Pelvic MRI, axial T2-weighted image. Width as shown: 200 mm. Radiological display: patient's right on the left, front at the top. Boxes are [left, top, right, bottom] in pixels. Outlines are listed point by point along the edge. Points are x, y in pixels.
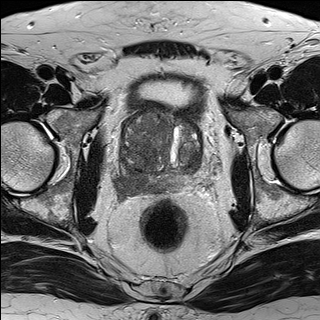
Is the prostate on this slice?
Yes.
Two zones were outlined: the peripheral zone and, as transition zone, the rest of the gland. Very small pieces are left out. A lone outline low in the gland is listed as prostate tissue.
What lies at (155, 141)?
The transition zone (TZ).
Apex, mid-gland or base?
Mid-gland.
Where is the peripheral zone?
Outline 121,157 132,168 150,174 184,173 193,169 202,158 204,166 199,179 186,189 164,194 128,194 116,182.